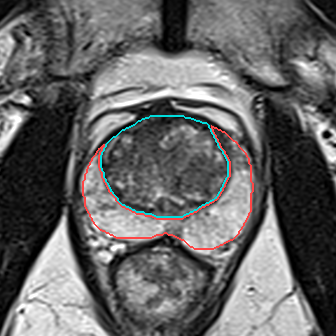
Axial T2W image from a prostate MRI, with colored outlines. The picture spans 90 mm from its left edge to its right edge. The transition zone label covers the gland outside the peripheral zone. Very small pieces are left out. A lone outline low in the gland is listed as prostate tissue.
{"red": "peripheral zone (PZ)", "cyan": "transition zone (TZ)"}